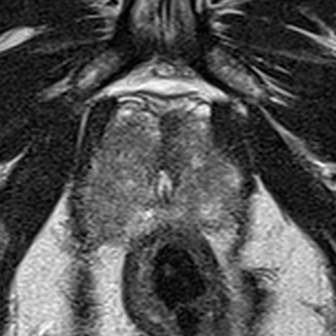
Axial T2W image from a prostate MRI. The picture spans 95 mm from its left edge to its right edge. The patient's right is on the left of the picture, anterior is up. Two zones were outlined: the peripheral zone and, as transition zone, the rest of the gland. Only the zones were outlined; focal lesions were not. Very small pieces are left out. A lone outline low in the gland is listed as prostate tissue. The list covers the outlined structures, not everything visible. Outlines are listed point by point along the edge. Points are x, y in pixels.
Level: apex. Position of the outlined prostate tissue: outline (143, 122) (177, 122) (208, 139) (233, 186) (217, 222) (121, 237) (94, 220) (94, 160) (113, 134).